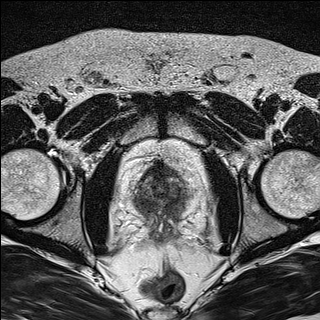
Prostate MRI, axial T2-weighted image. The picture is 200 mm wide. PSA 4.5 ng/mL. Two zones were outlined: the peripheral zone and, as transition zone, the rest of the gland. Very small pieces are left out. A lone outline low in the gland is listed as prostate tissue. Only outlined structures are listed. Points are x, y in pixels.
Findings: Level: base. The peripheral zone (PZ) is at (193, 190). Transition zone: (161, 188). The transition zone makes up about 45% of the gland's cross-section. The peripheral zone is hyperintense to the transition zone.